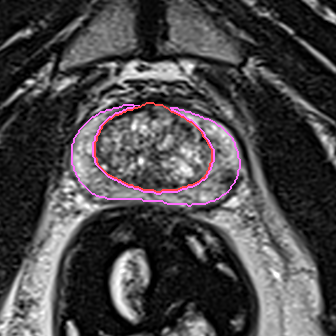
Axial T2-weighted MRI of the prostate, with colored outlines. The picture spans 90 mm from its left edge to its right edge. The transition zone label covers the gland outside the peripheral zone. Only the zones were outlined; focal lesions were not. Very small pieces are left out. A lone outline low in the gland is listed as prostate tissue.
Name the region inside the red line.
The transition zone (TZ).
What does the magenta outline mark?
The peripheral zone.
Level: mid-gland. The peripheral zone has higher T2 signal than the transition zone.